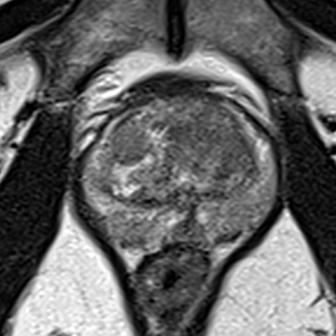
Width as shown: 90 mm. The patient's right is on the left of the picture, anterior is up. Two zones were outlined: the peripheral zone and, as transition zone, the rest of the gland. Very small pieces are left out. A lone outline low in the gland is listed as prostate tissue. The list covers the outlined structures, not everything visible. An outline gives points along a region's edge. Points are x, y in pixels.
Axial T2W image from a prostate MRI. The slice passes through the prostate at the mid-gland. The peripheral zone is at outline (230, 106) (259, 127) (278, 158) (278, 196) (261, 223) (235, 237) (191, 237) (136, 246) (113, 237) (96, 222) (84, 198) (84, 168) (107, 132) (98, 165) (101, 180) (127, 206) (151, 206) (179, 197) (215, 202) (242, 190) (254, 163) (250, 143). Position of the transition zone (TZ): outline (178, 93) (230, 106) (251, 142) (249, 184) (216, 203) (118, 203) (97, 168) (111, 123) (148, 98). On this slice the prostate is 53 mm wide and 41 mm front to back. The transition zone makes up about 60% of the gland's cross-section.